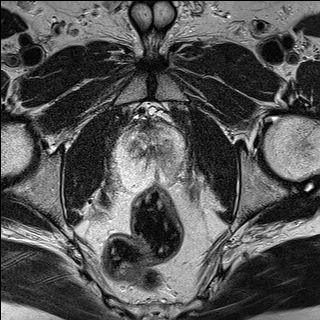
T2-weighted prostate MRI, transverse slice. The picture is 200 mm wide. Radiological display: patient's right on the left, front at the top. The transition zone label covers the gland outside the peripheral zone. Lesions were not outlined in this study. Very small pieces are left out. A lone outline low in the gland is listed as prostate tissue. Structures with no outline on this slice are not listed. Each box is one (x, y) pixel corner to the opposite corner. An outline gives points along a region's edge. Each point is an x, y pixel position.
Findings: The slice passes through the prostate at the mid-gland. The peripheral zone is at outline 166,124 175,127 186,142 186,161 180,176 171,184 158,184 141,191 125,189 114,168 114,147 120,136 124,150 133,160 159,162 171,154 176,144. Position of the transition zone: box (121, 122) to (176, 162). The gland measures 46 mm transverse by 43 mm anteroposterior on this slice. About 45% of the gland's area here is transition zone. The peripheral zone has higher T2 signal than the transition zone.